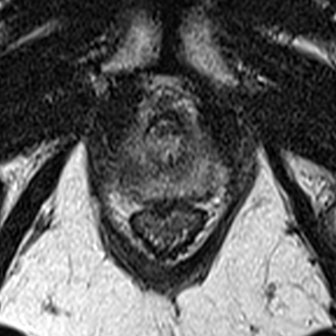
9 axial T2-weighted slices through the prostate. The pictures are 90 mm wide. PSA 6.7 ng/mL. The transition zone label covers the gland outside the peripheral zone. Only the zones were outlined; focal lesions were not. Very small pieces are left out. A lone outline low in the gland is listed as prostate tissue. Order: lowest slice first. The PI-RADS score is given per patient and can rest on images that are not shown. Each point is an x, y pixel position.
Picture 1, apex. The peripheral zone is at (197, 166).
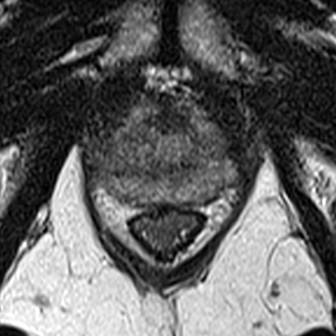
Picture 2, apex. Peripheral zone: (215, 169).
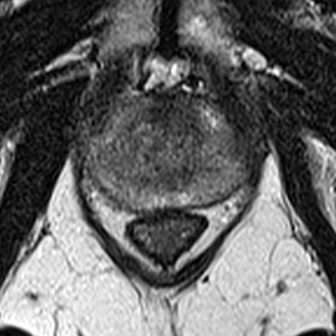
Picture 3, apex. Peripheral zone: (220, 172).
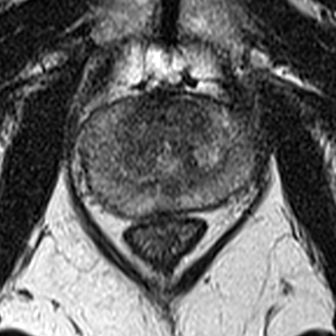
Picture 4, mid-gland. Position of the peripheral zone: (115, 193).
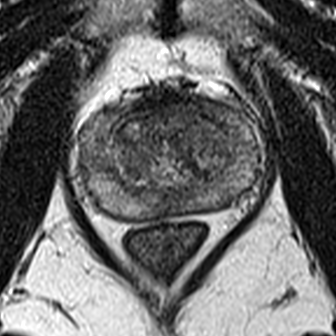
Picture 5, mid-gland. Peripheral zone: (113, 198).
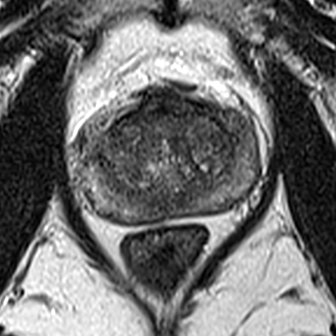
Picture 6, mid-gland. The peripheral zone is at (108, 199).
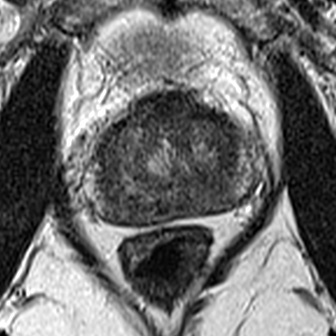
Picture 7, base. Peripheral zone: (236, 183).
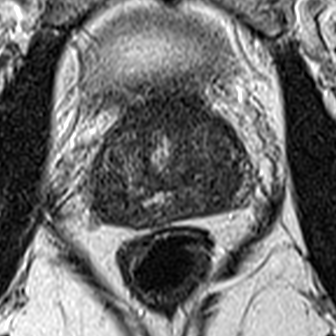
Picture 8, base. Transition zone: (167, 160).
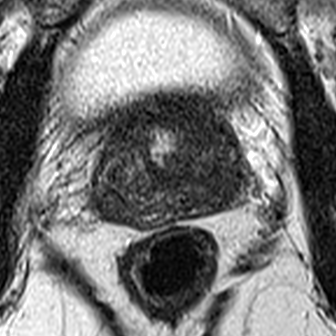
Picture 9, base. The transition zone is at (160, 166).
Summary: At its widest the gland measures about 46 mm transverse by 34 mm anteroposterior. The transition zone accounts for about 65% of the outlined gland volume. About 35% of the outlined gland is peripheral zone. Assessment category: PI-RADS 4 (clinically significant cancer likely).